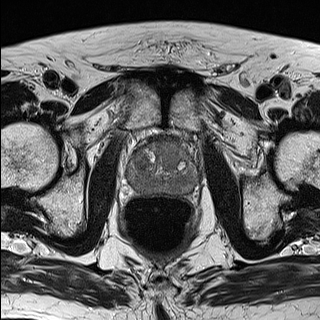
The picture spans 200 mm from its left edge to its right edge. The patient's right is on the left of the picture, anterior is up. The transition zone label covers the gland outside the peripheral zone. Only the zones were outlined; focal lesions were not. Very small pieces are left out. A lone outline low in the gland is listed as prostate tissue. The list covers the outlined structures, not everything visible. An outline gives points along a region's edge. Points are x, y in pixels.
Findings: Prostate MRI, axial T2-weighted image. Peripheral zone: outline 131,158 145,178 162,182 178,179 189,168 192,159 197,168 197,185 187,194 142,195 131,187 126,178 125,170. The transition zone is at outline 154,141 176,143 193,158 190,169 179,180 153,182 136,170 133,153. On this slice the prostate is 46 mm wide and 33 mm front to back. The transition zone makes up about 60% of the gland's cross-section.